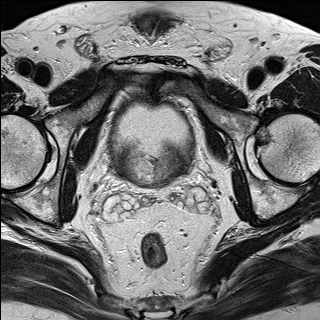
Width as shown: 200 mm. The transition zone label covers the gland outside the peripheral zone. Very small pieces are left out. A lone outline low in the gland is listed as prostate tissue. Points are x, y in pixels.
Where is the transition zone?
(146, 168).
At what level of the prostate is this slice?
Base.
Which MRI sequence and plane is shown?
Axial T2W image from a prostate MRI.